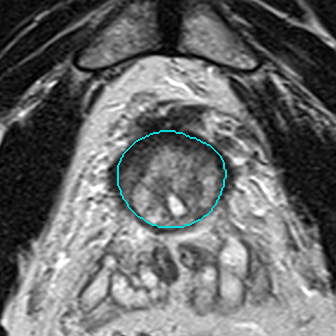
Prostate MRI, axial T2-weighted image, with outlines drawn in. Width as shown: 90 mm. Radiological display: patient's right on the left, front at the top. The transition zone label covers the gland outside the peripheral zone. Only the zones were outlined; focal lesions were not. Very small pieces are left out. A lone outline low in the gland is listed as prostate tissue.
Cyan: the transition zone (TZ).